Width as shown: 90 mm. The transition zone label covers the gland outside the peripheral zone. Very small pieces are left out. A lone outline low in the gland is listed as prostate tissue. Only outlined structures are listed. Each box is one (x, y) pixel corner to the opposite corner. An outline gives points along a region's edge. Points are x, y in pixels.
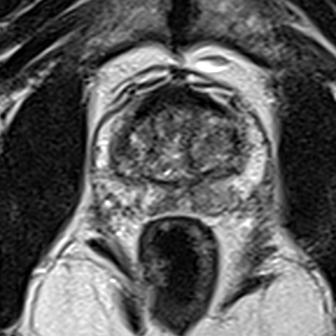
Axial T2W image from a prostate MRI. This slice is at the mid-gland. Position of the peripheral zone (PZ): outline 158,90 219,93 247,107 264,136 264,168 244,200 217,212 143,212 117,199 98,166 101,130 114,112, leaving out outline 171,93 212,99 237,121 242,158 224,180 162,188 132,174 127,130 142,108. Position of the transition zone (TZ): box (126, 95) to (240, 186). On this slice the prostate is 44 mm wide and 33 mm front to back. The peripheral zone is hyperintense to the transition zone.